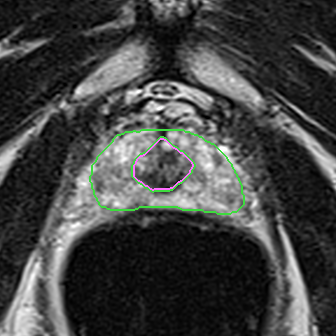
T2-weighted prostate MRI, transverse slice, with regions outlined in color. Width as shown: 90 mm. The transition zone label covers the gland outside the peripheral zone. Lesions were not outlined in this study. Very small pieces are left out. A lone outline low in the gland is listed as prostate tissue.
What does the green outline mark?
The peripheral zone.
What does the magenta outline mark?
The transition zone (TZ).
Level: apex. The gland measures 42 mm transverse by 23 mm anteroposterior on this slice. The transition zone makes up about 20% of the gland's cross-section. The peripheral zone has higher T2 signal than the transition zone.